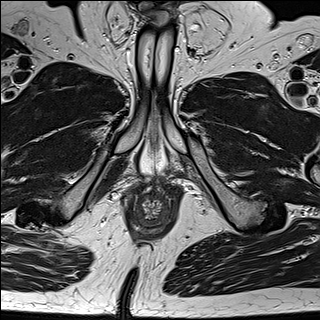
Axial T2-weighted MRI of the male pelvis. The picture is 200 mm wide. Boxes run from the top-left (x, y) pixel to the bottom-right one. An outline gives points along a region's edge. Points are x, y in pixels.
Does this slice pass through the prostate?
No. The slice lies below the apex of the gland.